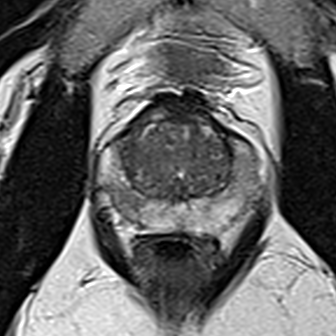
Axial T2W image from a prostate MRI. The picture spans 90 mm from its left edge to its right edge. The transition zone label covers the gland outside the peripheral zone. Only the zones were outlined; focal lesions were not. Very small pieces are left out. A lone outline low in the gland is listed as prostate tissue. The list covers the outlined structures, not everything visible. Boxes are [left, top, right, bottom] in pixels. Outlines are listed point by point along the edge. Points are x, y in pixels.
The slice passes through the prostate at the mid-gland. The peripheral zone is at outline 234,136 243,139 252,151 254,189 247,203 218,227 141,227 127,220 105,191 102,182 105,148 127,138 130,141 119,163 125,187 153,201 169,196 213,196 235,177 233,151 229,145. Transition zone (TZ): box [119, 110, 235, 201]. The gland measures 41 mm transverse by 31 mm anteroposterior on this slice. The peripheral zone has higher T2 signal than the transition zone.